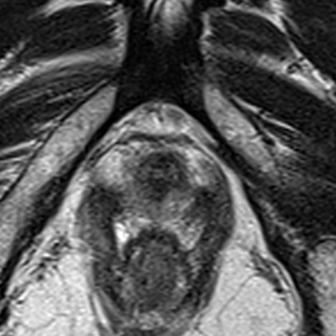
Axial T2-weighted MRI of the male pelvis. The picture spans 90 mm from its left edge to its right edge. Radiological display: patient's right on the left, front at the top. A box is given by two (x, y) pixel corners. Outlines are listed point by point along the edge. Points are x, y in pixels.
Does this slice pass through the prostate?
No. The slice is inferior to the prostate apex.